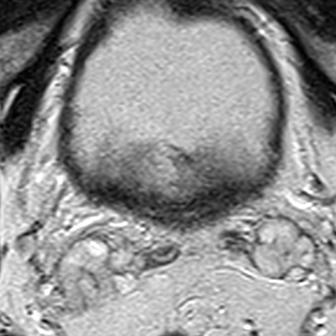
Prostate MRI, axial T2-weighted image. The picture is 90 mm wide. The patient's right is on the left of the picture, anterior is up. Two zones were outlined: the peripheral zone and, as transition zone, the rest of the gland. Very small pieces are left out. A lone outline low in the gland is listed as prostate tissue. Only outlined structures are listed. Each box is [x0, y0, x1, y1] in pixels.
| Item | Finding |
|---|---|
| Level | base |
| Transition zone | box [143, 149, 192, 197] |